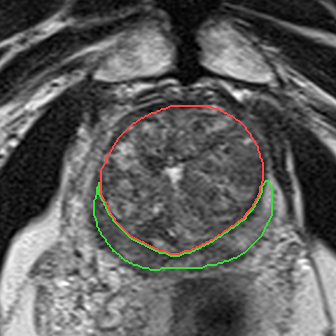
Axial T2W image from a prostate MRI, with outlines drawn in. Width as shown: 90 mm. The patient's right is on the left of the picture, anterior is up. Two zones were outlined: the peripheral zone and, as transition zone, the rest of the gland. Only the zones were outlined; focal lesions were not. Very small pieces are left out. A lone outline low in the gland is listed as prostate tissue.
The green line outlines the peripheral zone (PZ). Red: the transition zone (TZ).
The gland measures 48 mm transverse by 44 mm anteroposterior on this slice.